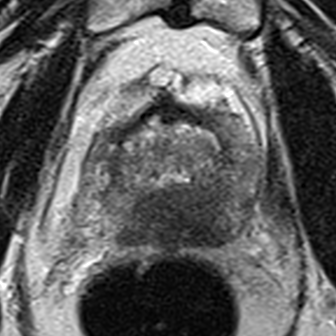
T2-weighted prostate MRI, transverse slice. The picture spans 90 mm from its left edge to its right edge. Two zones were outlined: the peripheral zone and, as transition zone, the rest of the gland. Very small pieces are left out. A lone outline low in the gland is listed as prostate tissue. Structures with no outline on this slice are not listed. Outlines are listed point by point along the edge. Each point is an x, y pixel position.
{"level": "mid-gland", "peripheral zone (PZ)": "outline 143,90 165,91 126,131 112,167 117,191 138,209 199,202 229,177 229,157 208,117 211,100 238,109 254,125 262,144 262,199 252,220 229,241 189,253 129,249 97,237 84,224 77,182 94,125 119,100", "transition zone": "outline 164,93 209,113 231,178 200,203 145,212 116,193 111,166 125,129"}